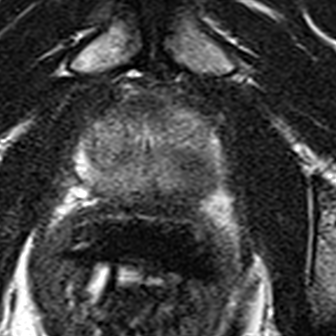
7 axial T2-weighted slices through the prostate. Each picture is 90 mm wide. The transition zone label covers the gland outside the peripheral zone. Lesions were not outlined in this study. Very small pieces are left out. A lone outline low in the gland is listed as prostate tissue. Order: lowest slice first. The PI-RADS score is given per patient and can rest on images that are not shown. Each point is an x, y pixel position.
Picture 1, apex. Transition zone: (176, 134).
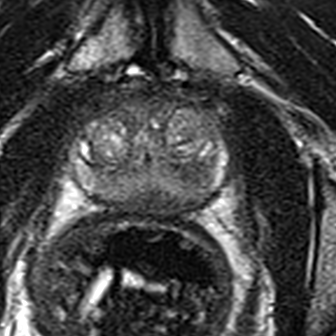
Picture 2, mid-gland. Transition zone: (171, 135).
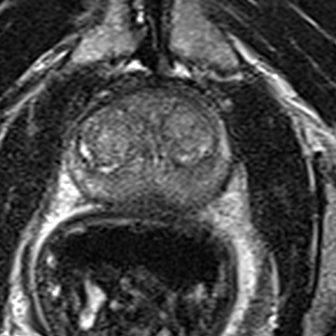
Picture 3, mid-gland. The transition zone is at (166, 125).
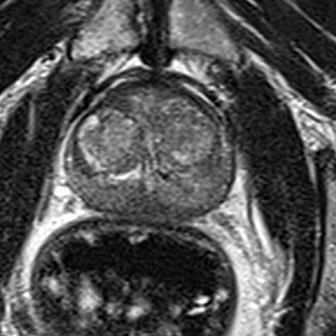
Picture 4, mid-gland. The transition zone is at (165, 130).
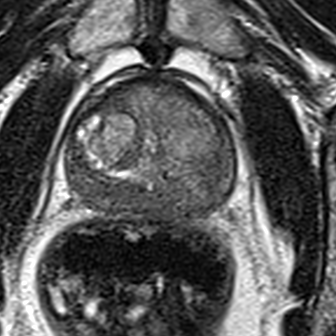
Picture 5, mid-gland. Transition zone: (145, 125).
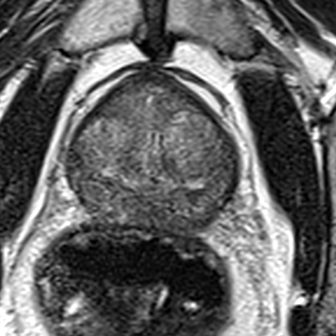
Picture 6. Position of the transition zone: (146, 133).
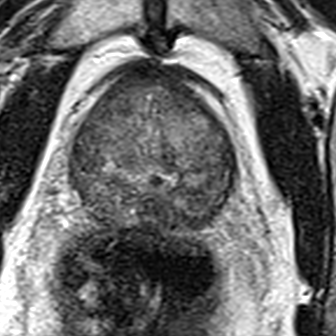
Picture 7. The transition zone is at (142, 132).
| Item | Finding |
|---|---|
| Gland | 43 x 38 mm (transverse x anteroposterior) at its widest |
| Transition zone | about 60% of the outlined gland |
| Peripheral zone | about 40% of the outlined gland |
| PI-RADS | 5 (clinically significant cancer highly likely) |